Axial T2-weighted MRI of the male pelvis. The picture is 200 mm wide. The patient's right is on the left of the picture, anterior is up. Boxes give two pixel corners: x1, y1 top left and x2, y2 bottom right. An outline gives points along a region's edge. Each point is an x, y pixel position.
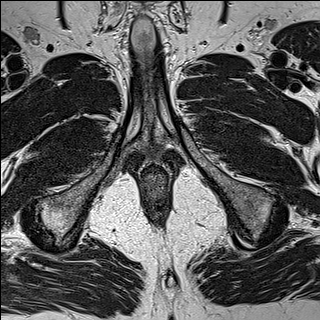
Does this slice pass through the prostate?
No. The slice is inferior to the prostate apex.